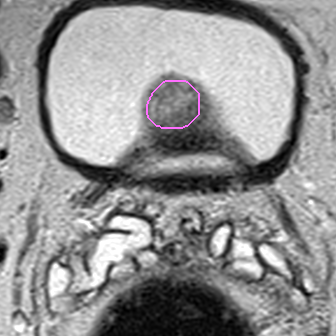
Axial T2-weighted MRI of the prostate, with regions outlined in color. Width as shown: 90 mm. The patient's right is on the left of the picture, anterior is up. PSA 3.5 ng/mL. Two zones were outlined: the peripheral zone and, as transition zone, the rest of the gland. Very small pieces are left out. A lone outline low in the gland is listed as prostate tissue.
The magenta line outlines the transition zone (TZ).
The slice passes through the prostate at the base.